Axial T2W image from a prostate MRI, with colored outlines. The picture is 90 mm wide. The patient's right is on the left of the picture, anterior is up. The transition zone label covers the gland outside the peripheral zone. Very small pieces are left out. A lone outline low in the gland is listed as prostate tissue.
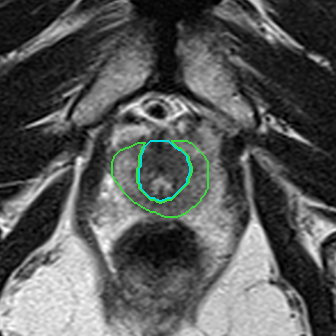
- Outlined in green: the peripheral zone (PZ).
- The cyan line outlines the transition zone.
Level: apex. On this slice the prostate is 26 mm wide and 21 mm front to back. The peripheral zone is hyperintense to the transition zone.